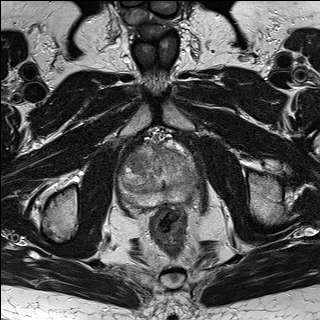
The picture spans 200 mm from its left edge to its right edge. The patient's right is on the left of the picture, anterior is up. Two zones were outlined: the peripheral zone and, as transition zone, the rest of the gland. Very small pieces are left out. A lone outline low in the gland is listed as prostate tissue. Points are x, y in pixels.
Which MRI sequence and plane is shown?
Axial T2-weighted MRI of the prostate.
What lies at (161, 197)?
The peripheral zone (PZ).
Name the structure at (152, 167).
The transition zone.